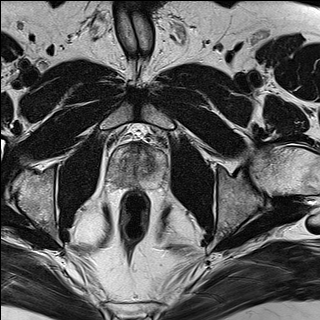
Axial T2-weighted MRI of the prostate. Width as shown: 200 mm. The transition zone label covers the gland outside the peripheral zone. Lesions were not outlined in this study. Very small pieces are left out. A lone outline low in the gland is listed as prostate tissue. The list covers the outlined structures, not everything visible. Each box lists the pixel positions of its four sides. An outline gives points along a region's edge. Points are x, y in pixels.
{"level": "mid-gland", "peripheral zone (PZ)": "outline (128, 143) (132, 143) (122, 154) (120, 163) (127, 172) (135, 176) (142, 176) (152, 170) (154, 162) (149, 148) (159, 149) (165, 154) (168, 162) (168, 171) (166, 179) (160, 187) (154, 189) (140, 188) (132, 184) (118, 187) (108, 181) (106, 175) (112, 155) (119, 147)", "transition zone (TZ)": "box left=120, top=142, right=154, bottom=176", "peripheral zone signal": "hyperintense to the transition zone"}